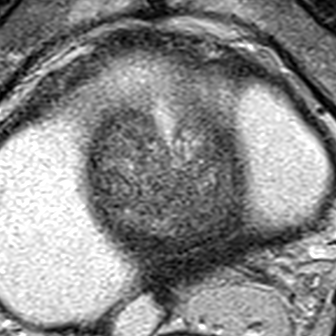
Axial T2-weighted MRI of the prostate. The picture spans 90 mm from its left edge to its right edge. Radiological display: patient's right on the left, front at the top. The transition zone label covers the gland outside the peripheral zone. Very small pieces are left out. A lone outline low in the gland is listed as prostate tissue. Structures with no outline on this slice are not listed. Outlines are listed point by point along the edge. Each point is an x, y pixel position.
- Level: base.
- Transition zone: outline (124, 113) (145, 116) (158, 137) (176, 136) (190, 117) (218, 133) (232, 157) (232, 188) (216, 220) (164, 235) (106, 215) (89, 160) (104, 123).